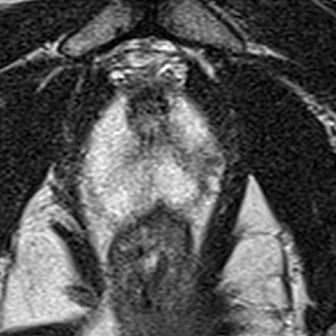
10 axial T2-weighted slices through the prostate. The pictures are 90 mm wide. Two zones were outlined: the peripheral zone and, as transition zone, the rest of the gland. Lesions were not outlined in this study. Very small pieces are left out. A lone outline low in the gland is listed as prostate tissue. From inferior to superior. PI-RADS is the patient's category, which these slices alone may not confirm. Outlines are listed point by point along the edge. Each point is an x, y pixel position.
Picture 1, apex. Peripheral zone: outline (176, 93) (199, 109) (213, 137) (211, 166) (201, 188) (184, 202) (131, 214) (109, 211) (99, 204) (85, 173) (94, 121) (121, 97) (122, 123) (134, 147) (165, 148) (178, 133).
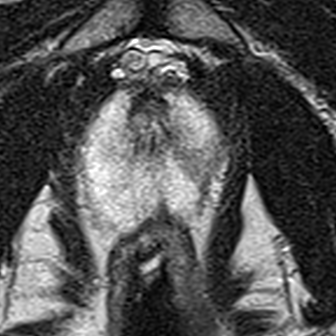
Picture 2, apex. The peripheral zone is at outline (128, 87) (135, 97) (123, 120) (123, 149) (143, 166) (170, 164) (186, 145) (186, 122) (167, 88) (194, 97) (213, 116) (223, 137) (223, 160) (211, 194) (196, 210) (162, 212) (118, 226) (87, 199) (79, 175) (87, 126) (107, 99).
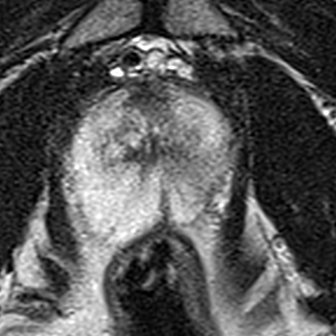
Picture 3, mid-gland. Position of the peripheral zone: outline (125, 85) (127, 96) (106, 122) (99, 152) (101, 170) (111, 179) (158, 179) (184, 169) (199, 154) (201, 126) (181, 111) (171, 86) (203, 97) (222, 116) (232, 161) (225, 191) (210, 211) (111, 239) (95, 232) (80, 208) (71, 178) (71, 139) (85, 111).
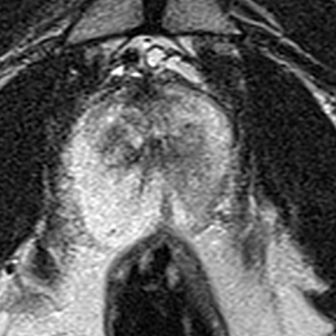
Picture 4, mid-gland. Position of the peripheral zone: outline (188, 88) (208, 95) (234, 130) (234, 173) (220, 208) (196, 228) (159, 230) (128, 244) (92, 239) (66, 189) (66, 142) (78, 116) (84, 112) (89, 147) (109, 171) (172, 176) (199, 158) (211, 132) (201, 103).
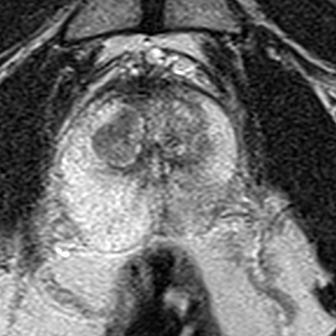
Picture 5, mid-gland. Peripheral zone: outline (170, 83) (207, 92) (232, 119) (239, 138) (232, 189) (218, 215) (200, 230) (119, 249) (95, 244) (78, 230) (59, 199) (57, 165) (64, 139) (90, 102) (112, 93) (89, 119) (94, 156) (145, 179) (181, 174) (203, 157) (211, 125).
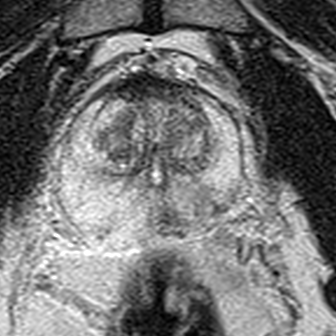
Picture 6, mid-gland. Peripheral zone: outline (110, 90) (90, 129) (90, 154) (104, 172) (119, 182) (163, 182) (200, 171) (212, 158) (207, 95) (239, 133) (244, 169) (232, 201) (201, 225) (151, 238) (104, 240) (83, 230) (59, 201) (56, 156) (81, 108).
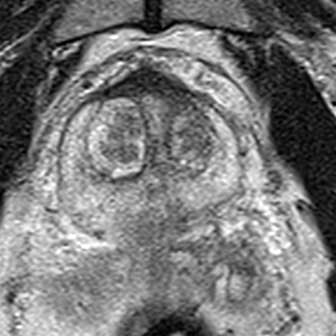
Picture 7, mid-gland. Position of the peripheral zone: outline (100, 95) (101, 108) (85, 129) (85, 172) (98, 183) (142, 186) (203, 171) (218, 153) (218, 134) (204, 99) (232, 126) (239, 143) (239, 182) (232, 196) (210, 211) (131, 235) (100, 230) (78, 216) (59, 187) (59, 140) (78, 109).
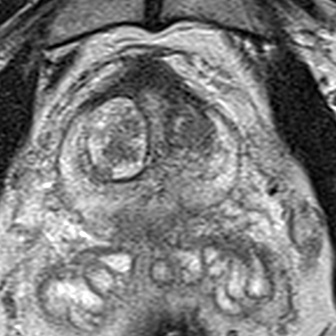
Picture 8, base. Peripheral zone: outline (209, 109) (229, 125) (239, 152) (234, 180) (215, 204) (154, 225) (127, 228) (88, 216) (64, 192) (61, 149) (66, 133) (84, 111) (80, 167) (100, 183) (123, 186) (182, 162) (215, 158) (220, 151) (220, 129).
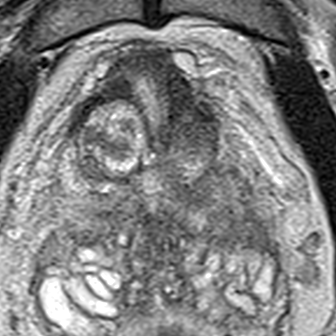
Picture 9, base. The transition zone is at outline (112, 98) (135, 103) (156, 132) (188, 110) (207, 117) (214, 130) (207, 164) (149, 196) (85, 193) (70, 173) (72, 142) (87, 114).
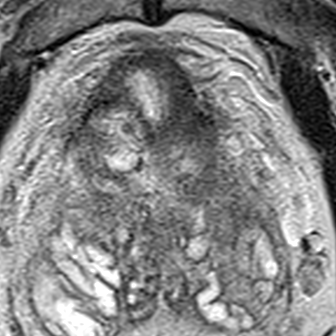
Picture 10, base. The transition zone is at outline (116, 104) (133, 109) (154, 134) (163, 134) (186, 120) (203, 125) (208, 132) (204, 154) (182, 167) (156, 162) (122, 169) (100, 167) (89, 155) (87, 135) (92, 121).
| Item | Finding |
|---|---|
| Gland | 49 x 44 mm (transverse x anteroposterior) at its widest |
| Transition zone | about 45% of the outlined gland |
| PI-RADS | 4 (clinically significant cancer likely) |